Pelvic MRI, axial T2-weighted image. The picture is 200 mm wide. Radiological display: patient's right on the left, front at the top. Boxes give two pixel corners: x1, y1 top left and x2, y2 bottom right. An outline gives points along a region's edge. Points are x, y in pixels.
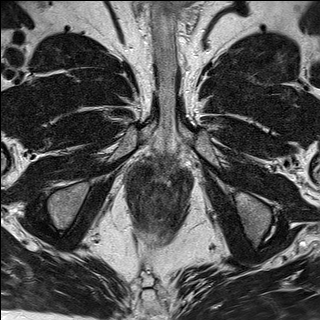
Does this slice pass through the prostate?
No. The slice lies below the apex of the gland.